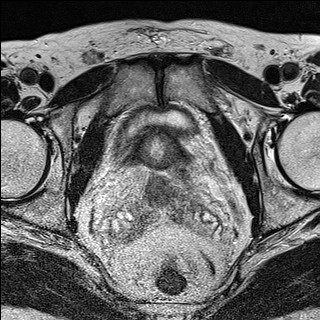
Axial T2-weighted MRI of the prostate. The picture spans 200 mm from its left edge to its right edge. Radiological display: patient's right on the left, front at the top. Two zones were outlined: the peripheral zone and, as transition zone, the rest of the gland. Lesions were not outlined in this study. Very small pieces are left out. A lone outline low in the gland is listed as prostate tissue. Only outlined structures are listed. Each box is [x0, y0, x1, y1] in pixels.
Findings: This slice is at the base. The transition zone is at box [140, 129, 181, 168].